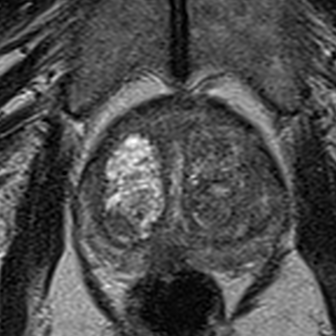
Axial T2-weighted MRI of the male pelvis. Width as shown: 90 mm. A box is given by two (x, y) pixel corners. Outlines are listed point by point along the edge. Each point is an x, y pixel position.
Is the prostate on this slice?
Yes.
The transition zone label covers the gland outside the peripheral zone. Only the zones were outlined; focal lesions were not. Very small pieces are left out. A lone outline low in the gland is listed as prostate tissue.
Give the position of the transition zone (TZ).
Outline (177, 97) (215, 102) (247, 121) (277, 166) (284, 206) (250, 237) (111, 244) (91, 219) (84, 174) (115, 126).
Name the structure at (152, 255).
The peripheral zone (PZ).